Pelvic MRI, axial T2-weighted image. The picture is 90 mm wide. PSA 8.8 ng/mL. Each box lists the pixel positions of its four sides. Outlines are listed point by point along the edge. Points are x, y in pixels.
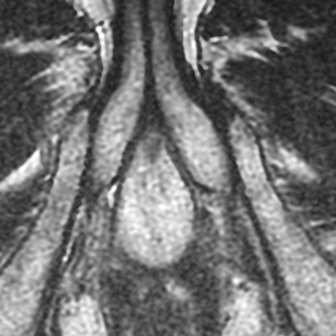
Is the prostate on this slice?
No. The slice is inferior to the prostate apex.